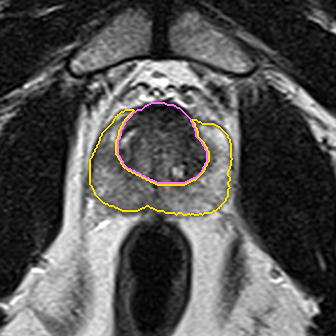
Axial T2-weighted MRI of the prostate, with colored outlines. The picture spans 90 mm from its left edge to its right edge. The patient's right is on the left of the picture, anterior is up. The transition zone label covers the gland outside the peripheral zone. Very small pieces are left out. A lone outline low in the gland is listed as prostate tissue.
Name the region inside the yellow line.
The peripheral zone.
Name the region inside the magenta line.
The transition zone (TZ).
This slice is at the mid-gland. The peripheral zone is hyperintense to the transition zone.